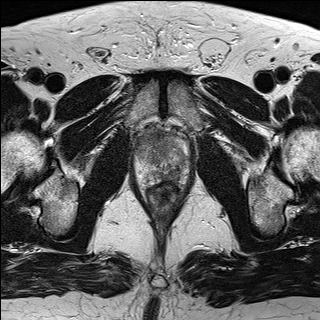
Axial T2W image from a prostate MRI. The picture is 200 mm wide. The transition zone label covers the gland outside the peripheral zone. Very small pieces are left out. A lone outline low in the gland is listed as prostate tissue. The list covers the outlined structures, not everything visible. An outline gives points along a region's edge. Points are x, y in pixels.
{"level": "apex", "outlined prostate tissue": "outline (149, 136) (177, 141) (180, 158) (164, 165) (143, 161) (139, 147)"}